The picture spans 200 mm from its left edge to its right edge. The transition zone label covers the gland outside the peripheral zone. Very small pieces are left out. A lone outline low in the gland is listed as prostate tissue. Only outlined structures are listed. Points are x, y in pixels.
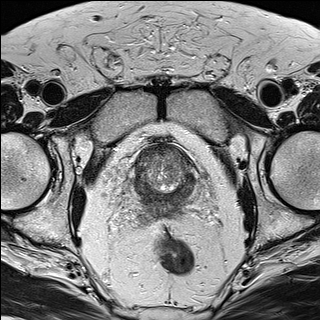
Axial T2W image from a prostate MRI. This slice is at the mid-gland. Position of the peripheral zone: (161, 200). Position of the transition zone (TZ): (164, 168). On this slice the prostate is 38 mm wide and 40 mm front to back. About 55% of the gland's area here is transition zone.